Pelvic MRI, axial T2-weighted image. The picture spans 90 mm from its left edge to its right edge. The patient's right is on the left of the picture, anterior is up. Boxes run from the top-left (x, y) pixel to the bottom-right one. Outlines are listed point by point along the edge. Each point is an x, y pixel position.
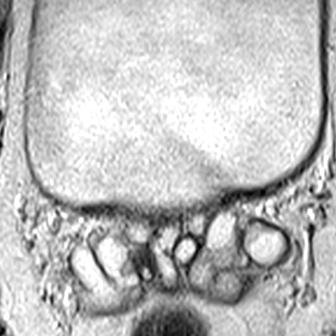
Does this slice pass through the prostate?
The prostate is not on this slice. The slice lies above the base of the gland.